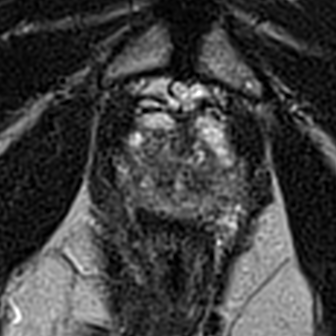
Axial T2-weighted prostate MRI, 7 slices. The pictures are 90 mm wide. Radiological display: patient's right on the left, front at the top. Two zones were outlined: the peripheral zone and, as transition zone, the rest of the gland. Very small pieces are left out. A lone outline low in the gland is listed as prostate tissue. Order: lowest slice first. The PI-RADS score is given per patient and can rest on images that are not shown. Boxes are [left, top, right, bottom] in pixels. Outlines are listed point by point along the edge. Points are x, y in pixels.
Picture 1, apex. Peripheral zone (PZ): box [115, 111, 240, 216].
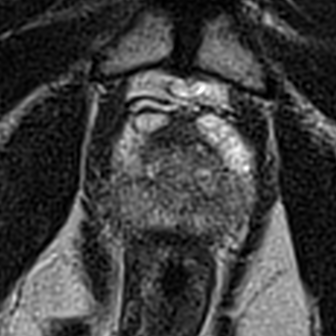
Picture 2, apex. The peripheral zone (PZ) is at box [109, 114, 258, 236].
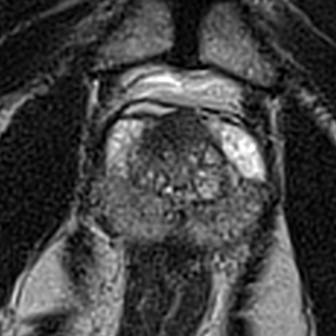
Picture 3, mid-gland. Peripheral zone (PZ): box [100, 117, 267, 245].
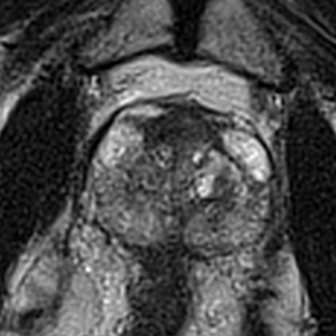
Picture 4, mid-gland. Peripheral zone (PZ): outline 130,123 140,123 144,133 127,156 130,179 155,204 172,210 189,210 224,195 232,183 232,164 220,150 220,133 225,127 252,135 270,164 270,207 261,227 225,248 133,242 113,233 95,207 92,170 101,143.
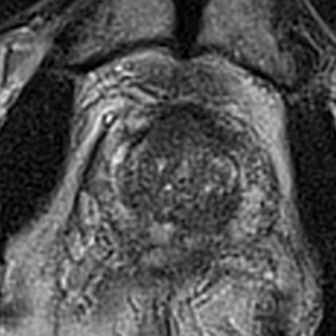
Picture 5, mid-gland. The peripheral zone (PZ) is at outline 136,126 143,127 121,165 124,197 131,207 181,233 215,233 221,230 229,222 238,202 238,172 232,157 236,144 252,159 261,179 261,209 255,221 243,233 201,248 180,248 161,239 139,236 121,227 104,198 100,173 109,147.
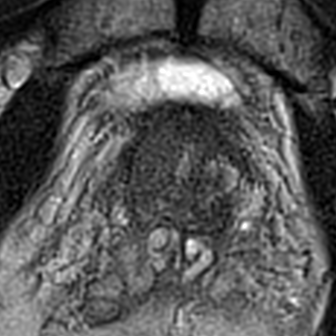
Picture 6, base. The transition zone (TZ) is at box [124, 120, 240, 230].
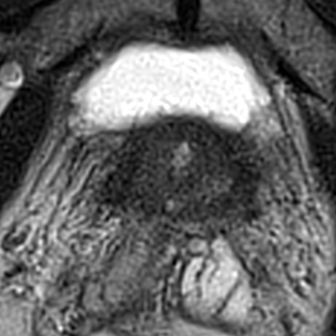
Picture 7, base. The transition zone (TZ) is at box [135, 131, 229, 219].
- Largest cross-section: about 48 x 36 mm (transverse x anteroposterior).
- About 50% of the outlined gland is transition zone.
- Assessment category: PI-RADS 5 (clinically significant cancer highly likely).